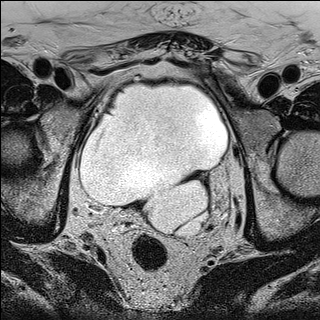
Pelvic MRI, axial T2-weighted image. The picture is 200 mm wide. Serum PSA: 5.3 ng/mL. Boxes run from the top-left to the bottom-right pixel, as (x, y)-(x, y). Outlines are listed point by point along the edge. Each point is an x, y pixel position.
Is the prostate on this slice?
This slice does not pass through the prostate. The slice is superior to the prostate base.